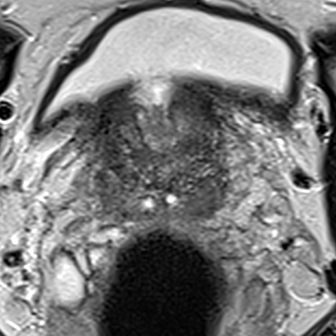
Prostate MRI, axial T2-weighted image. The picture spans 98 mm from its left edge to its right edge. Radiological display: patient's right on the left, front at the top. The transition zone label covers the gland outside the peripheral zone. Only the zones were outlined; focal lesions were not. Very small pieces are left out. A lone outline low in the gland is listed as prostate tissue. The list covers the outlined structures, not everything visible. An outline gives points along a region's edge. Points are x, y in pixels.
- The slice passes through the prostate at the base.
- The peripheral zone (PZ) is at outline 215,130 222,132 237,147 246,167 246,183 242,194 221,211 227,199 227,166 220,147 220,137.
- Transition zone: outline 166,103 185,107 221,136 228,200 194,223 122,221 90,187 97,137 129,107.
- The gland measures 45 mm transverse by 34 mm anteroposterior on this slice.
- The transition zone makes up about 90% of the gland's cross-section.